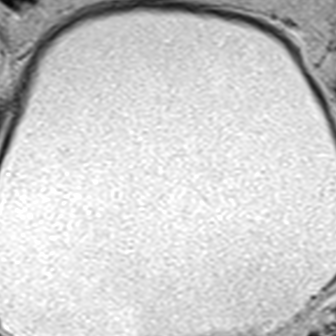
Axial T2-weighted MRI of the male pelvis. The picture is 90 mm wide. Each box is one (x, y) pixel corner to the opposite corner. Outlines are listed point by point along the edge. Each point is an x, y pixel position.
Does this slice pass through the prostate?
No. The slice lies above the base of the gland.